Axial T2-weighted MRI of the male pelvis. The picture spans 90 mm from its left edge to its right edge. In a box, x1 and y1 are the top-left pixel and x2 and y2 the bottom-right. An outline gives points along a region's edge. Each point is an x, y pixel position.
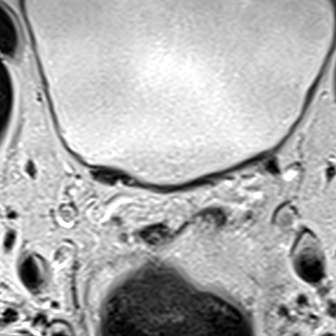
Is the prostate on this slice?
This slice does not pass through the prostate. The slice is superior to the prostate base.